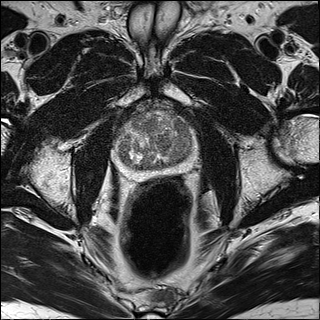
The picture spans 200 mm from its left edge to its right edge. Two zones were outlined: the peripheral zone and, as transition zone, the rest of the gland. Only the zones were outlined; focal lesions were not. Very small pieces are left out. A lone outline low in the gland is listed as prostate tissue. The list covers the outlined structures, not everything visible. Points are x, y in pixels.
Axial T2W image from a prostate MRI. The peripheral zone (PZ) is at (188, 162). The transition zone is at (156, 139). The peripheral zone is hyperintense to the transition zone.